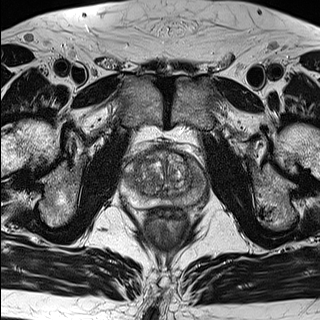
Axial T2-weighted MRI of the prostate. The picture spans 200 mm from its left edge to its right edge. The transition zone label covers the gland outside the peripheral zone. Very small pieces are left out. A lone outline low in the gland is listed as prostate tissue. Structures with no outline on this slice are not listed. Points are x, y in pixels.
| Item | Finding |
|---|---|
| Level | mid-gland |
| Peripheral zone (PZ) | (132, 195) |
| Transition zone (TZ) | (163, 173) |
| Transition zone share | about 55% of the gland's area |